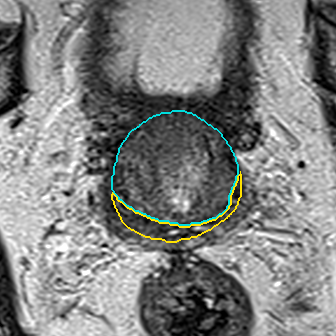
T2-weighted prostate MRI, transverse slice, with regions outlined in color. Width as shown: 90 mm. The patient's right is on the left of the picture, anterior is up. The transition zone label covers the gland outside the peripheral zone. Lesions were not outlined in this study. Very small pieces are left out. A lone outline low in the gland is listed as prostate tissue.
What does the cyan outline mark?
The transition zone (TZ).
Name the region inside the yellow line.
The peripheral zone (PZ).
The gland measures 35 mm transverse by 36 mm anteroposterior on this slice.